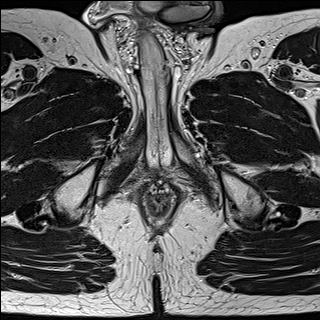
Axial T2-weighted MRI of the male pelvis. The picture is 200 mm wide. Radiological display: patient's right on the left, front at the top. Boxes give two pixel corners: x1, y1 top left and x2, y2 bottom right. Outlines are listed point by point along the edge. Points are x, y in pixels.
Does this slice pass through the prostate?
The prostate is not on this slice. The slice lies below the apex of the gland.